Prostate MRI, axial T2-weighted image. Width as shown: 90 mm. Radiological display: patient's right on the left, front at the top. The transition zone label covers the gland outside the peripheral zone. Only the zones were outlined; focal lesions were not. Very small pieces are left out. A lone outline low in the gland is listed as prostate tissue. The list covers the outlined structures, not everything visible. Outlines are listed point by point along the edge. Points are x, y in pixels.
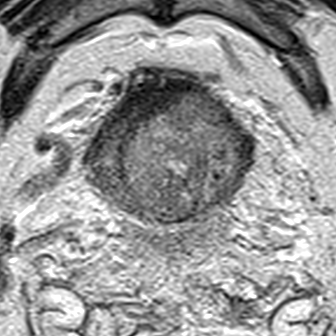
Findings: Position of the transition zone: outline 188,92 218,103 237,126 249,156 244,179 191,217 156,222 127,212 93,174 100,130 138,101.